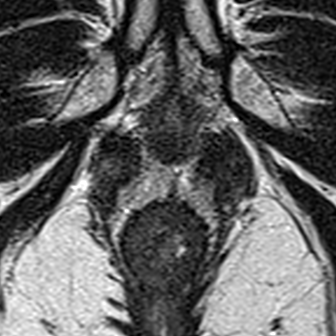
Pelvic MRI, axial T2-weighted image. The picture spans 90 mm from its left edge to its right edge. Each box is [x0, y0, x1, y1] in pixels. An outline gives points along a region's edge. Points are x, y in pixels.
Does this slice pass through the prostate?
No. The slice is inferior to the prostate apex.